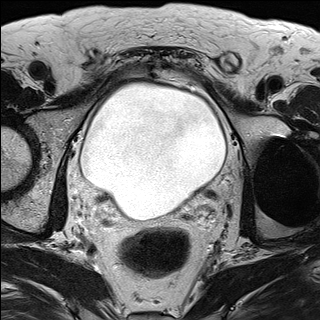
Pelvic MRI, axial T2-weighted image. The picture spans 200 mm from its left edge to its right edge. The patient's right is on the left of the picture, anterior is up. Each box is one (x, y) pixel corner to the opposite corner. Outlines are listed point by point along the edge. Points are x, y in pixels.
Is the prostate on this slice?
This slice does not pass through the prostate. The slice lies above the base of the gland.